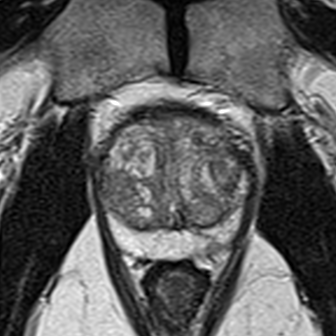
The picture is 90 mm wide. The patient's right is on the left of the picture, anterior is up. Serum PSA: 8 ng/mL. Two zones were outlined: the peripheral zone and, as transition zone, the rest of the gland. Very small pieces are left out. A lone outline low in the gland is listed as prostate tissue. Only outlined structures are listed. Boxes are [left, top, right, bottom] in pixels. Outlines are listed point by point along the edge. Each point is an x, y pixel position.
Axial T2-weighted MRI of the prostate. The peripheral zone is at outline 248,164 249,198 235,235 222,246 183,261 138,261 126,256 110,237 103,210 137,228 210,226 228,211 238,177. The transition zone is at box [100, 112, 247, 228]. The peripheral zone is hyperintense to the transition zone.